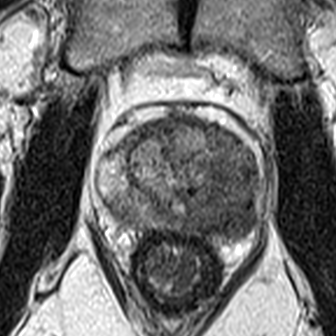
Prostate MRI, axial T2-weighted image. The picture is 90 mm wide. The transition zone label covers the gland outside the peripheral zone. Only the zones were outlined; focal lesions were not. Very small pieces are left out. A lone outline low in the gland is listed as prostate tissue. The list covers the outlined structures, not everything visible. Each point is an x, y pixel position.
Peripheral zone (PZ): (227, 213). The transition zone (TZ) is at (175, 163). The gland measures 42 mm transverse by 32 mm anteroposterior on this slice.